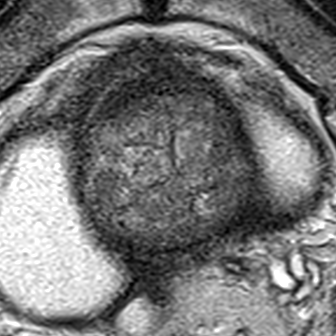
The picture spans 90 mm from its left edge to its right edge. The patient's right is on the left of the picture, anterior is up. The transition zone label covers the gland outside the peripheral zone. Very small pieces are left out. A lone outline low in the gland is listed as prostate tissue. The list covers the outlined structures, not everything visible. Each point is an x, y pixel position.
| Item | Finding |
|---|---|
| Study | Axial T2-weighted MRI of the prostate |
| Level | base |
| Transition zone (TZ) | (167, 171) |